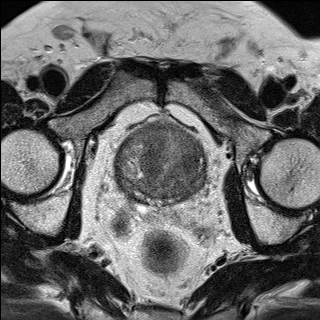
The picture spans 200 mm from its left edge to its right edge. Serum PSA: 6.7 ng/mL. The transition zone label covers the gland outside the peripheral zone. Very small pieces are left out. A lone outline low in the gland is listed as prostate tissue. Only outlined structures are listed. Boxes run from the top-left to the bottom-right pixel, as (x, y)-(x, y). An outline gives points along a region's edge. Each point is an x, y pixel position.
Axial T2W image from a prostate MRI. Peripheral zone (PZ): outline (115, 174) (123, 177) (134, 187) (156, 198) (166, 195) (181, 194) (192, 187) (199, 178) (205, 176) (201, 186) (193, 193) (169, 203) (154, 204) (139, 200) (127, 193) (122, 188). The transition zone (TZ) is at box (114, 115)-(206, 198).